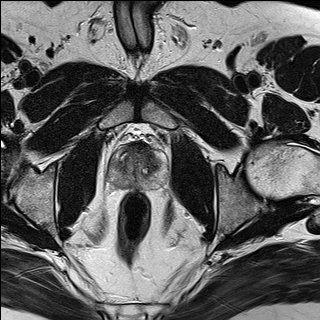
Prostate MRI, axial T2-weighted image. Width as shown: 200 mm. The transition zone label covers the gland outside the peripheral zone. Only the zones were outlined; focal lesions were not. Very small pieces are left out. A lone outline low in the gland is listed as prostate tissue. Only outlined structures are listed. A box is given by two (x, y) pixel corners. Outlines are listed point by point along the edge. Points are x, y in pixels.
- This slice is at the mid-gland.
- Position of the peripheral zone (PZ): outline (122, 144) (127, 144) (120, 154) (119, 163) (124, 170) (136, 176) (148, 176) (152, 174) (156, 170) (158, 163) (151, 148) (163, 151) (168, 157) (169, 166) (166, 184) (156, 190) (144, 190) (132, 186) (120, 188) (113, 185) (107, 177) (107, 165) (112, 154).
- Transition zone (TZ): box (119, 141)-(158, 176).
- About 45% of the gland's area here is transition zone.
- The peripheral zone is hyperintense to the transition zone.